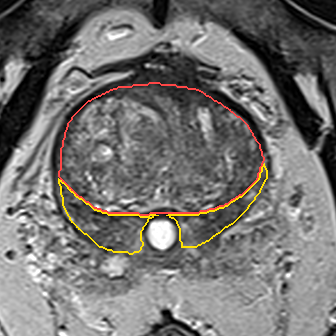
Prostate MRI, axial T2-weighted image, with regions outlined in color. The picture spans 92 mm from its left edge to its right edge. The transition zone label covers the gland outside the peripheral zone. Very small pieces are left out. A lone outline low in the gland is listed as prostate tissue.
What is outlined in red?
The transition zone.
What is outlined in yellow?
The peripheral zone.
On this slice the prostate is 58 mm wide and 48 mm front to back. The transition zone makes up about 80% of the gland's cross-section.